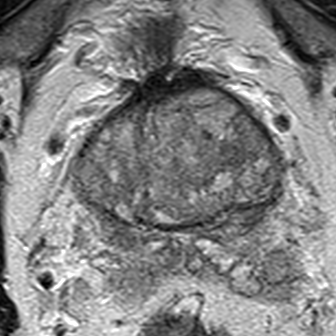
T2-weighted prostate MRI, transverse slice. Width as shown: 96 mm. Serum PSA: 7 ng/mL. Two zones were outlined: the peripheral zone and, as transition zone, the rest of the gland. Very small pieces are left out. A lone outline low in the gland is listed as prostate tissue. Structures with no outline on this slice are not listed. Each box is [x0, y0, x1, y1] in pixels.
Findings: Transition zone: box [79, 87, 279, 230].